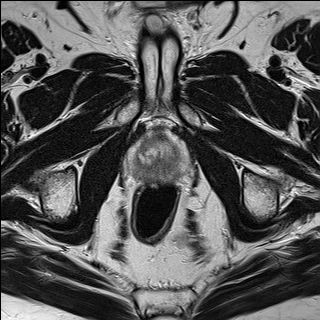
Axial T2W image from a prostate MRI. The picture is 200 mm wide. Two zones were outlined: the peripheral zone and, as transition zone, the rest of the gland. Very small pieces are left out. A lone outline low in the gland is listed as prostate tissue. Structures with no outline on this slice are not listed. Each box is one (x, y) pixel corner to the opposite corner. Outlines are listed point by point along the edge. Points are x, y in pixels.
{"peripheral zone (PZ)": "outline 165,134 176,135 185,144 189,153 189,165 187,170 181,176 163,183 152,183 138,179 128,169 126,156 131,146 139,140 144,139 137,148 135,159 137,164 143,170 155,173 161,172 171,168 175,164 178,157 178,150 172,141 162,135", "transition zone": "box (135, 136) to (178, 173)", "gland size": "39 x 31 mm (transverse x anteroposterior)", "transition zone share": "about 50% of the gland's area"}